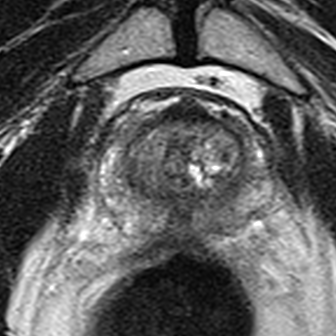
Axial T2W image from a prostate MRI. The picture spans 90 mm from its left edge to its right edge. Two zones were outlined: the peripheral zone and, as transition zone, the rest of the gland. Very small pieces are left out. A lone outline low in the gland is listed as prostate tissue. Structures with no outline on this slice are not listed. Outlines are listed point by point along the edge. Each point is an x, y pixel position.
- Level: mid-gland.
- Position of the peripheral zone (PZ): outline (130, 120) (147, 121) (127, 143) (123, 172) (137, 195) (150, 204) (205, 206) (226, 199) (249, 160) (240, 132) (265, 147) (265, 194) (251, 213) (215, 232) (172, 237) (130, 227) (113, 212) (99, 182) (99, 163) (109, 134).
- Transition zone: outline (167, 110) (216, 117) (240, 132) (250, 161) (227, 200) (156, 207) (137, 196) (122, 173) (126, 142).
- On this slice the prostate is 45 mm wide and 34 mm front to back.
- About 55% of the gland's area here is transition zone.